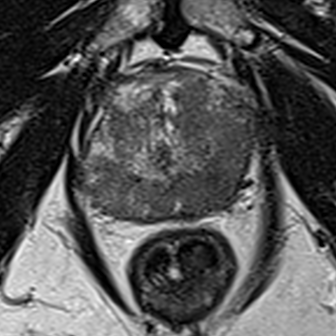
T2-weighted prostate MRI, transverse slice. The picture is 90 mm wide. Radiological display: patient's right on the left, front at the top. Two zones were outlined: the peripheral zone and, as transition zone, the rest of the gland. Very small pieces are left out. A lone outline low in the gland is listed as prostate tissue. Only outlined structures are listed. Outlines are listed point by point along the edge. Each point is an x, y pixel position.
The peripheral zone is at outline 243,140 253,140 254,148 242,181 225,203 210,208 164,217 129,215 109,205 88,177 88,159 101,159 136,175 177,182. Position of the transition zone: outline 167,64 220,76 250,113 254,140 178,183 86,159 110,88. About 70% of the gland's area here is transition zone.